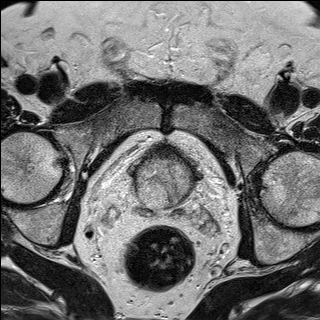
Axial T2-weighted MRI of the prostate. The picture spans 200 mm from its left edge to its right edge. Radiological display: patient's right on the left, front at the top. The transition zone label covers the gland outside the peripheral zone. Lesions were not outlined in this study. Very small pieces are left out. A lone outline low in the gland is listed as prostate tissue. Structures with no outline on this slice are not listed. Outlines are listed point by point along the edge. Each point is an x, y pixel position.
- The transition zone is at outline 163,152 181,156 191,165 196,186 175,207 150,210 134,190 133,172 145,157.